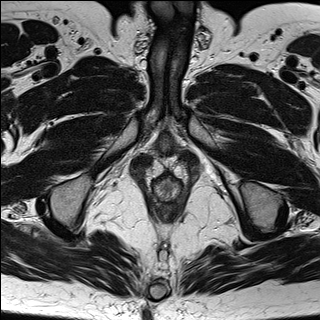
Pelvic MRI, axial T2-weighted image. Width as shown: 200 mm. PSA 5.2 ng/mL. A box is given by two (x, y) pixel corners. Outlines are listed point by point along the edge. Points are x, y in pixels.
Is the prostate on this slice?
The prostate is not on this slice. The slice is inferior to the prostate apex.